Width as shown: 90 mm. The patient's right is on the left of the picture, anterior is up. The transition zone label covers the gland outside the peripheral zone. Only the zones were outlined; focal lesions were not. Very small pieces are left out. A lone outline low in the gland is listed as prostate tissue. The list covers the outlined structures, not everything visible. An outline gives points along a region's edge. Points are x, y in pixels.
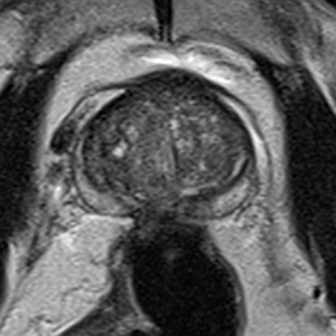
Axial T2W image from a prostate MRI. This slice is at the mid-gland. The peripheral zone (PZ) is at outline 91,121 92,133 87,143 85,160 87,171 98,187 117,185 142,194 202,199 221,192 237,180 252,160 255,180 231,213 213,220 148,213 102,213 87,205 78,189 73,165 76,143 83,127. Transition zone: outline 157,82 194,86 247,128 254,158 222,193 185,200 91,183 84,161 91,117. The gland measures 49 mm transverse by 37 mm anteroposterior on this slice. The transition zone makes up about 75% of the gland's cross-section.